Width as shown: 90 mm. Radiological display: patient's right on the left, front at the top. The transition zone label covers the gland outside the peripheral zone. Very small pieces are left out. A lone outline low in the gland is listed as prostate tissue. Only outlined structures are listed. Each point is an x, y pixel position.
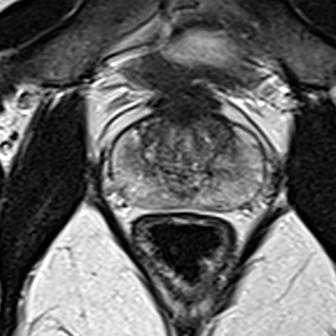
{"study": "Prostate MRI, axial T2-weighted image", "level": "mid-gland", "peripheral zone (PZ)": "(129, 169)", "transition zone": "(185, 152)", "peripheral zone signal": "hyperintense to the transition zone"}